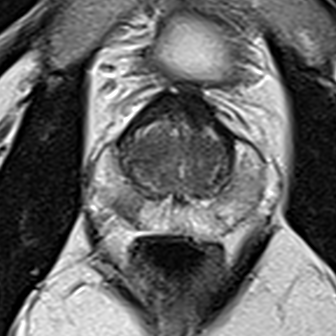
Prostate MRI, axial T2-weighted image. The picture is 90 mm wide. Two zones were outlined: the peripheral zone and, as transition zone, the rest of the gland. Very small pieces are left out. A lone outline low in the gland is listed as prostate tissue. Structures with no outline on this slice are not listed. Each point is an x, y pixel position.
{"level": "mid-gland", "peripheral zone (PZ)": "(206, 218)", "transition zone (TZ)": "(169, 157)", "peripheral zone signal": "hyperintense to the transition zone"}